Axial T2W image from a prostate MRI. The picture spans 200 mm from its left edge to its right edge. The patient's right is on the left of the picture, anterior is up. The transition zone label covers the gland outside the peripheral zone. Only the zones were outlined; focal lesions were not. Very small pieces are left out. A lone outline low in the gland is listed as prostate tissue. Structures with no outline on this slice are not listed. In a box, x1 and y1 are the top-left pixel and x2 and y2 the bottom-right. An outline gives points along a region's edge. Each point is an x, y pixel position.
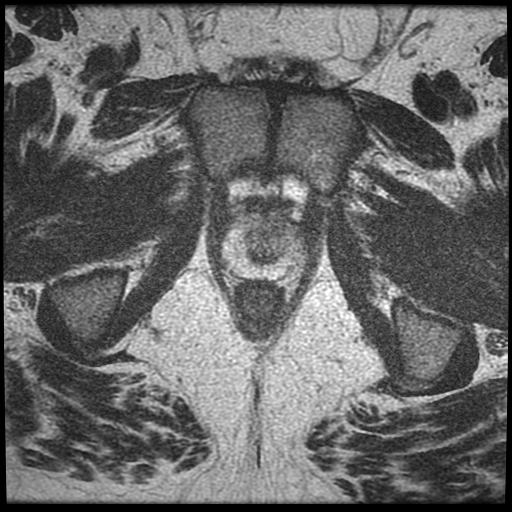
- This slice is at the apex.
- The peripheral zone is at outline 250,214 259,215 261,222 247,237 245,252 256,262 269,262 280,252 284,245 283,229 286,226 294,225 301,230 304,252 284,278 274,281 248,280 234,275 226,266 222,257 225,233 233,223.
- Position of the transition zone: box x1=245 y1=215 x2=291 y2=263.
- On this slice the prostate is 32 mm wide and 26 mm front to back.
- The transition zone makes up about 35% of the gland's cross-section.
- The peripheral zone is hyperintense to the transition zone.